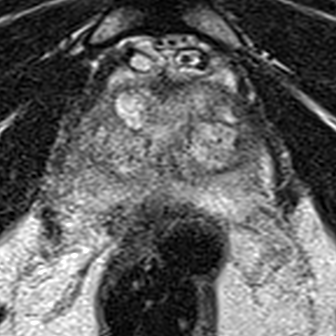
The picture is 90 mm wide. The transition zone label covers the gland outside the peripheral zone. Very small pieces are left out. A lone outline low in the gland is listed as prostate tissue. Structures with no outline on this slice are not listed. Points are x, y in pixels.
- Prostate MRI, axial T2-weighted image.
- Peripheral zone: (232, 188).
- Position of the transition zone (TZ): (180, 131).
- On this slice the prostate is 49 mm wide and 33 mm front to back.